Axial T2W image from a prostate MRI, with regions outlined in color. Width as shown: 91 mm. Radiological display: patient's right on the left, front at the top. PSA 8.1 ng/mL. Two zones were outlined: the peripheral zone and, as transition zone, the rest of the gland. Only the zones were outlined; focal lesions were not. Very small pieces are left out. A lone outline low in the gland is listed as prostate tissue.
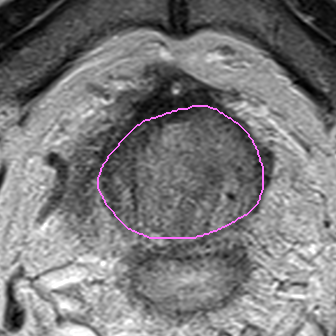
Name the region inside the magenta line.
The transition zone.